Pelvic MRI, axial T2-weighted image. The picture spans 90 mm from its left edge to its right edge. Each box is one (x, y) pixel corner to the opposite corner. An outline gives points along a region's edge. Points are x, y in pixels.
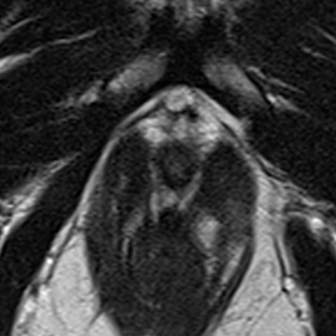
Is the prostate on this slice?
No. The slice is inferior to the prostate apex.